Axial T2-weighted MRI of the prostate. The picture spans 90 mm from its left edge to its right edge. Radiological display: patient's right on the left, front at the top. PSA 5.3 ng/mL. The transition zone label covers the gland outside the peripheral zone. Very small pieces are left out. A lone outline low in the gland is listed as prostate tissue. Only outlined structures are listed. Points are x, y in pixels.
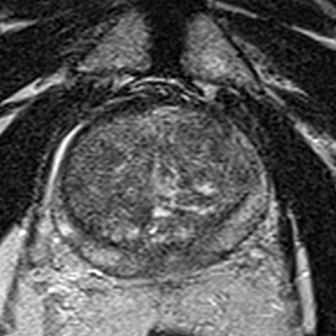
Peripheral zone (PZ): (143, 262). Transition zone (TZ): (147, 176). The gland measures 58 mm transverse by 46 mm anteroposterior on this slice.